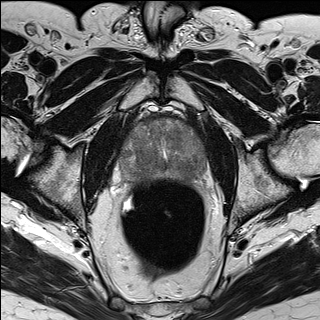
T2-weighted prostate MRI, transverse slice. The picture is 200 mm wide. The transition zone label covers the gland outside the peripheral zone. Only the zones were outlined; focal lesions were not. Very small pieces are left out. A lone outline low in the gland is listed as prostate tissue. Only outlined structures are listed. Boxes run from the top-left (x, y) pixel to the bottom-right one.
- Outlined prostate tissue: box (119, 115) to (208, 184).